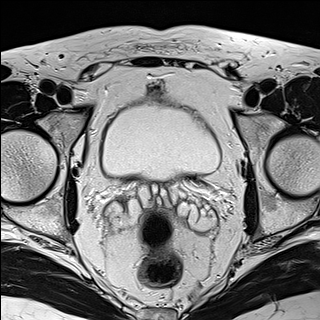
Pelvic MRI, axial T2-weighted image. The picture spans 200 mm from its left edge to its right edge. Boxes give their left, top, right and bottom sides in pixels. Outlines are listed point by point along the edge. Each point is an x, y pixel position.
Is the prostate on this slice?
No. The slice lies above the base of the gland.